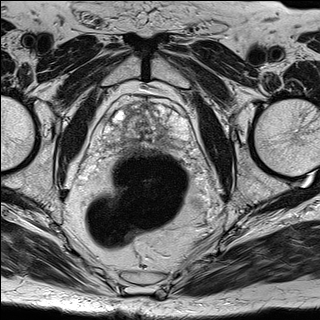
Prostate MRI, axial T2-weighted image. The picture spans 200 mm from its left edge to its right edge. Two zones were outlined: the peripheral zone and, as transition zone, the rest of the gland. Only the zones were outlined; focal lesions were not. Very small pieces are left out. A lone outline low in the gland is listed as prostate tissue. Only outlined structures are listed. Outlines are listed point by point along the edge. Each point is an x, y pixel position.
Findings: The peripheral zone (PZ) is at outline (134, 102) (138, 103) (123, 127) (123, 133) (127, 138) (160, 141) (166, 137) (166, 131) (152, 115) (152, 107) (157, 103) (168, 106) (189, 124) (188, 148) (179, 153) (123, 151) (106, 144) (103, 129) (108, 120) (119, 108). Position of the transition zone (TZ): outline (141, 101) (154, 102) (152, 114) (168, 135) (163, 140) (140, 141) (124, 136) (124, 123).